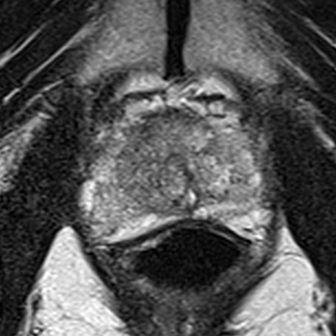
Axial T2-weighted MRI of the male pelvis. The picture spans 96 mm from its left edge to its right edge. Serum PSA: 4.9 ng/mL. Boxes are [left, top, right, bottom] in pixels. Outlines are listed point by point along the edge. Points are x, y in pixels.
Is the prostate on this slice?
Yes.
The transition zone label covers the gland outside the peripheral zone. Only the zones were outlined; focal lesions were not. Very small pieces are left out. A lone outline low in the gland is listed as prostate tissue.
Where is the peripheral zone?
(205, 204).
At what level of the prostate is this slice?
Apex.
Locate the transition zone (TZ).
(176, 159).